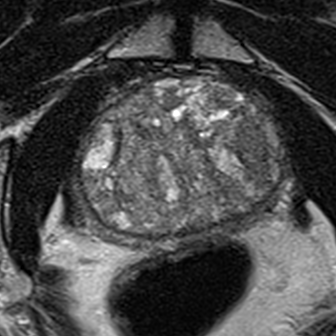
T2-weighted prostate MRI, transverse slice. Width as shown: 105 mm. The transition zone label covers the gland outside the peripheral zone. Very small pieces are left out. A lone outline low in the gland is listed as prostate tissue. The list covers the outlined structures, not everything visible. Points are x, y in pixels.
- Peripheral zone: (144, 241).
- Transition zone (TZ): (189, 150).
- The gland measures 67 mm transverse by 56 mm anteroposterior on this slice.